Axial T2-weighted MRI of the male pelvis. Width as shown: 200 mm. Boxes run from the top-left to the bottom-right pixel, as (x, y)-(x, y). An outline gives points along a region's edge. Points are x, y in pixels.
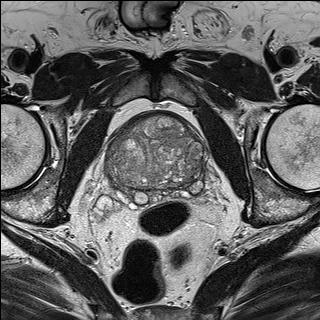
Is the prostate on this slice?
Yes.
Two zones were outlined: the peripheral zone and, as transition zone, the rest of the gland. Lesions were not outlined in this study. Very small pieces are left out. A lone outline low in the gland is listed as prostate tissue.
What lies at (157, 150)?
The transition zone.